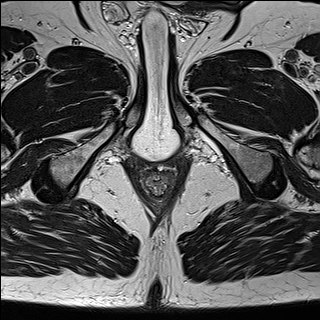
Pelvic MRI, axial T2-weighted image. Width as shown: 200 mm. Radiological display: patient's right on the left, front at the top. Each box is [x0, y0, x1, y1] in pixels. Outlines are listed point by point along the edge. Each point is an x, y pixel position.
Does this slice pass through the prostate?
No. The slice is inferior to the prostate apex.